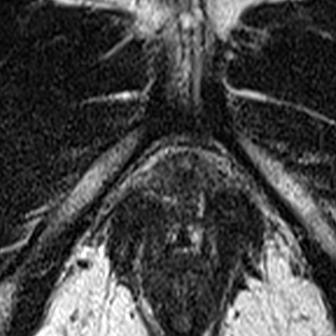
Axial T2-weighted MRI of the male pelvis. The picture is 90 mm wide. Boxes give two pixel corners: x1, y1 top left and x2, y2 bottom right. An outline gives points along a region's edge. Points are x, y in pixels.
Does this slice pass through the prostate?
No. The slice is inferior to the prostate apex.